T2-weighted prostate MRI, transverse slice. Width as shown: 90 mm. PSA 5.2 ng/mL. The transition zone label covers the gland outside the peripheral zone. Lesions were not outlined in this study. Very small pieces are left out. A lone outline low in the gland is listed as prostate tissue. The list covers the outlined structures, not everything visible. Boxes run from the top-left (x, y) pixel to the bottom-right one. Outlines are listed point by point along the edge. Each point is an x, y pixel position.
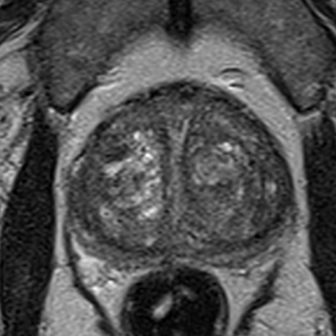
Peripheral zone (PZ): outline 69,207 98,236 133,252 152,252 172,243 196,250 234,248 259,238 290,207 290,215 276,245 254,262 219,264 200,257 173,255 153,266 132,268 105,262 86,250 76,236. Transition zone: box (70, 85) to (290, 252). On this slice the prostate is 59 mm wide and 49 mm front to back. About 90% of the gland's area here is transition zone.